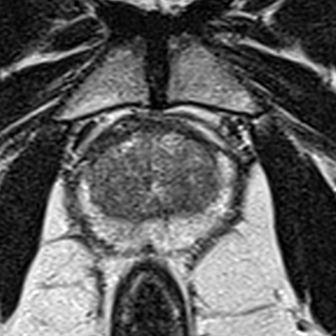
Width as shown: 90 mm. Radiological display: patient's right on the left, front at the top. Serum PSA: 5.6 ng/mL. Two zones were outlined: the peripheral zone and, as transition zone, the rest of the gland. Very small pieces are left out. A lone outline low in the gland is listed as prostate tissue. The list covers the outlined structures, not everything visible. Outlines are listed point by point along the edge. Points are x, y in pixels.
Prostate MRI, axial T2-weighted image. Peripheral zone (PZ): outline 215,150 235,170 233,202 219,230 202,245 174,254 122,254 110,249 91,230 79,211 77,189 85,174 91,199 106,214 118,219 201,212 217,196 219,189. Position of the transition zone (TZ): outline 138,131 172,131 214,148 219,197 195,216 105,216 90,200 84,169. On this slice the prostate is 43 mm wide and 33 mm front to back. About 60% of the gland's area here is transition zone. The peripheral zone has higher T2 signal than the transition zone.